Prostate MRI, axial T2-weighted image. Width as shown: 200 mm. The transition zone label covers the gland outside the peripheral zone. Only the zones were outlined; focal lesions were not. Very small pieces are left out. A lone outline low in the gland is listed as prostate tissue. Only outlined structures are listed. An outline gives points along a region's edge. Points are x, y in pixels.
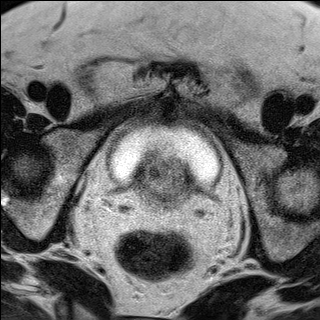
- The slice passes through the prostate at the base.
- The transition zone is at outline 155,161 176,165 187,175 189,189 183,197 165,205 141,191 143,171.